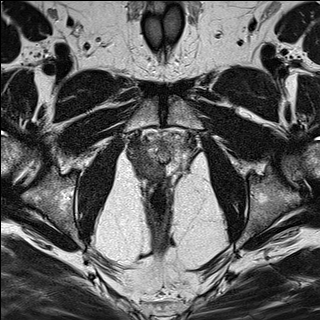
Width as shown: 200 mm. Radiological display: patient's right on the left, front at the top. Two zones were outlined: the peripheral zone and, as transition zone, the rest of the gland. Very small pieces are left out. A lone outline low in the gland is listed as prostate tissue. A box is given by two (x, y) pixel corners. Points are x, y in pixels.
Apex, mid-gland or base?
Apex.
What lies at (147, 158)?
The peripheral zone (PZ).
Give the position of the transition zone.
Box (156, 146)-(171, 165).
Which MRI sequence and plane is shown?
Axial T2W image from a prostate MRI.